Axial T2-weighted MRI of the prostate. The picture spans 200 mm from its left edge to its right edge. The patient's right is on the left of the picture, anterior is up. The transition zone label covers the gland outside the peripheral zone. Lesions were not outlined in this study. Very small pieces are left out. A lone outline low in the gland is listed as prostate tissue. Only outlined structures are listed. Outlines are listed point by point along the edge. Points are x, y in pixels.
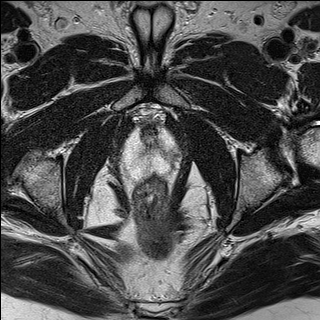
{"level": "apex", "peripheral zone (PZ)": "outline (161, 126) (171, 133) (177, 145) (177, 154) (172, 167) (165, 173) (153, 174) (143, 178) (132, 177) (126, 171) (122, 161) (122, 150) (126, 138) (138, 128) (138, 139) (141, 147) (146, 151) (156, 150) (162, 143)", "transition zone": "outline (153, 124) (162, 128) (162, 144) (157, 150) (145, 151) (138, 140) (138, 127)", "peripheral zone signal": "hyperintense to the transition zone"}